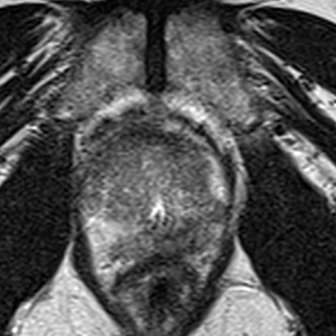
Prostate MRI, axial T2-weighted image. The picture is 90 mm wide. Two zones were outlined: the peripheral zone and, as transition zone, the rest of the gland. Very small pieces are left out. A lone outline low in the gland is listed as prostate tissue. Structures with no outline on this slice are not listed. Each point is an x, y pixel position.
{"level": "apex", "outlined prostate tissue": "(149, 177)"}